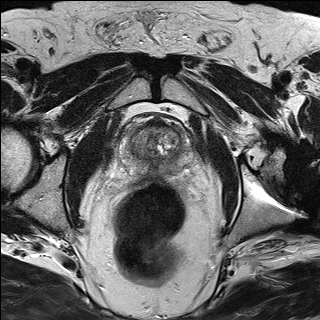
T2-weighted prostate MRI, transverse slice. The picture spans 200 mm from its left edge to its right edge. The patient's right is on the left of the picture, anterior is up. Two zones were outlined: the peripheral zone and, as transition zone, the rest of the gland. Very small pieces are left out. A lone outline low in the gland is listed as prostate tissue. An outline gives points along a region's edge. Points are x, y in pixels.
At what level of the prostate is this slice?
Mid-gland.
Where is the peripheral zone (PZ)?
Outline (132, 126) (140, 126) (133, 132) (129, 148) (139, 161) (144, 163) (164, 163) (173, 160) (183, 144) (179, 131) (190, 137) (191, 153) (189, 160) (183, 167) (169, 174) (149, 176) (132, 172) (125, 166) (119, 153) (122, 134).
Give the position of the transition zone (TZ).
Outline (148, 122) (169, 125) (179, 131) (183, 145) (174, 160) (165, 163) (143, 163) (135, 159) (129, 149) (131, 135) (135, 129).